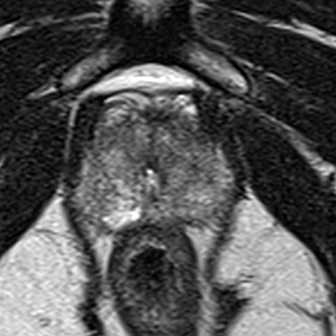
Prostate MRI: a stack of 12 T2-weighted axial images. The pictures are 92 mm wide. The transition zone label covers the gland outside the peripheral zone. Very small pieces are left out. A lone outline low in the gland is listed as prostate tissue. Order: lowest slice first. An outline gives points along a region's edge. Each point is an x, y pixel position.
Picture 1, apex. Position of the outlined prostate tissue: outline 148,117 179,124 196,143 201,161 186,172 156,162 129,172 109,169 103,144 111,132.
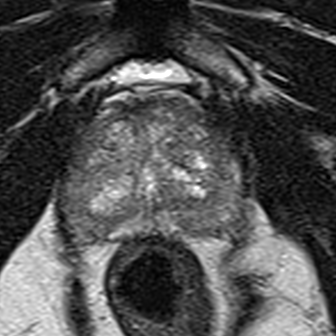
Picture 2, apex. Transition zone (TZ): outline 157,98 200,109 229,143 220,206 146,205 126,216 71,207 63,174 83,133.
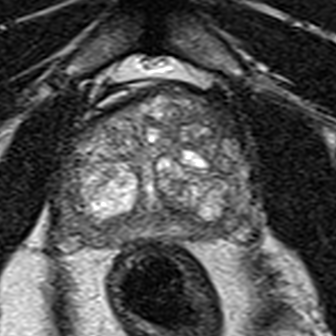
Picture 3, apex. The transition zone (TZ) is at outline 161,87 199,94 231,124 244,155 233,206 207,226 153,217 102,231 62,200 67,150 94,119.
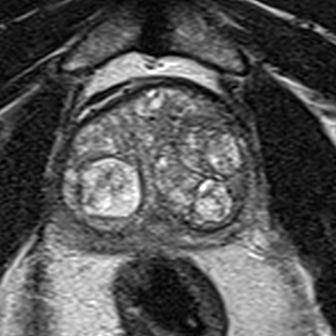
Picture 4, apex. Transition zone (TZ): outline 159,83 200,90 230,111 249,144 249,195 215,231 153,220 117,238 99,235 69,214 57,189 64,146 102,106.
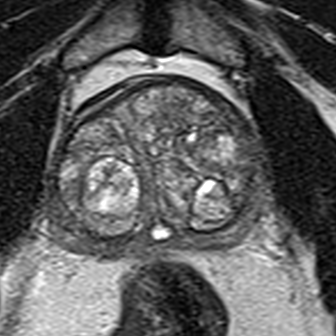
Picture 5, mid-gland. The transition zone (TZ) is at outline 144,79 204,86 248,125 259,186 227,230 109,241 61,212 52,186 61,138 97,100.
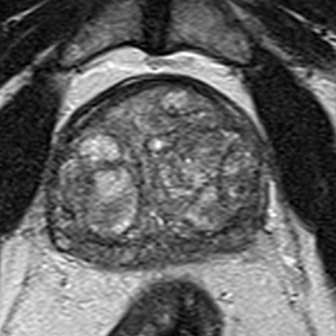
Picture 6, mid-gland. The transition zone (TZ) is at outline 141,75 200,82 251,122 266,179 256,203 224,232 105,239 54,212 49,169 62,134 99,94.
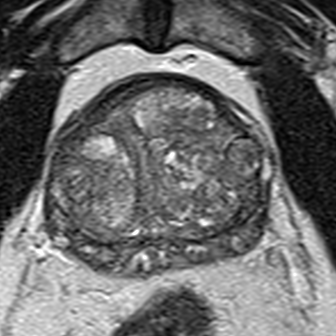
Picture 7, mid-gland. The transition zone (TZ) is at outline 143,74 188,79 243,114 266,157 266,189 252,214 218,232 110,245 79,232 54,207 50,169 65,132 98,95.
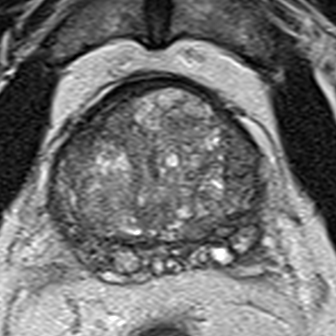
Picture 8. The transition zone (TZ) is at outline 145,73 214,92 247,125 268,171 251,217 201,239 112,246 55,212 49,183 62,138 99,94.
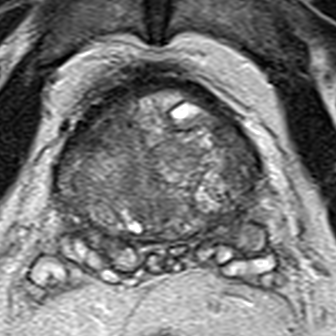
Picture 9, base. The transition zone (TZ) is at outline 137,78 204,92 253,148 258,172 249,200 213,231 177,242 116,242 67,213 57,172 71,135 108,92.
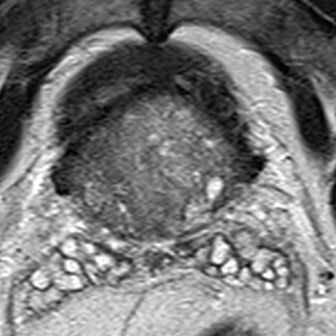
Picture 10, base. Transition zone (TZ): outline 140,86 200,103 228,131 241,162 231,200 203,226 165,241 108,229 77,181 89,126 112,99.
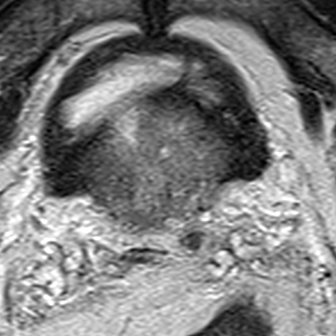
Picture 11, base. The transition zone (TZ) is at outline 153,100 201,112 229,155 216,207 173,230 144,230 115,215 86,168 91,138.
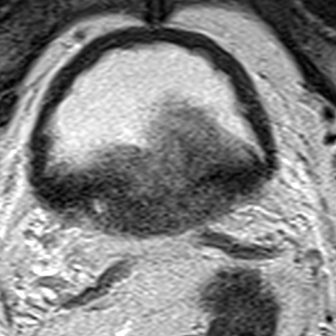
Picture 12, base. Position of the transition zone (TZ): outline 173,111 215,132 225,174 202,213 154,227 109,203 102,167 115,147 146,138.
- At its widest the gland measures about 61 mm transverse by 54 mm anteroposterior.
- About 90% of the outlined gland is transition zone.
- About 10% of the outlined gland is peripheral zone.